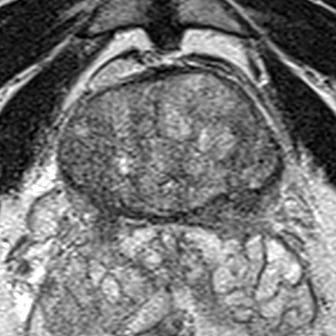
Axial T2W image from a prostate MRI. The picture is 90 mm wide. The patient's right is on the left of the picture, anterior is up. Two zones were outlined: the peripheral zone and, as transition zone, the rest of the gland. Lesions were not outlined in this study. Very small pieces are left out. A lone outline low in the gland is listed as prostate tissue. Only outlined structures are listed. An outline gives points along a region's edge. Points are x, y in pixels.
- The transition zone (TZ) is at outline (174, 75) (215, 77) (253, 107) (277, 149) (269, 189) (173, 219) (123, 215) (80, 196) (60, 169) (74, 114) (99, 94).